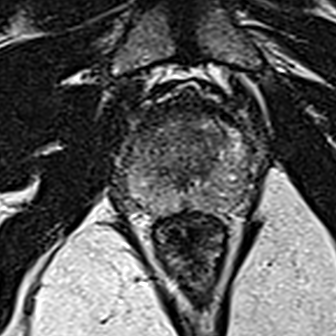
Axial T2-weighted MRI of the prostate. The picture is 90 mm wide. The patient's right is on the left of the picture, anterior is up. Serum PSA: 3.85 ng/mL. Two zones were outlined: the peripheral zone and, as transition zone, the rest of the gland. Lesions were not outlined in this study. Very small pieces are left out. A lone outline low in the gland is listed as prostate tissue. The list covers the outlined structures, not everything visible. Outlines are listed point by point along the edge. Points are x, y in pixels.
Position of the peripheral zone (PZ): outline 221,124 236,131 246,156 243,193 233,208 182,208 169,215 149,215 132,201 127,191 127,161 147,135 155,169 172,184 186,184 217,165 225,144. Transition zone (TZ): outline 186,118 219,121 227,145 214,171 171,186 149,160 149,133. The gland measures 32 mm transverse by 26 mm anteroposterior on this slice. The transition zone makes up about 40% of the gland's cross-section. The peripheral zone has higher T2 signal than the transition zone.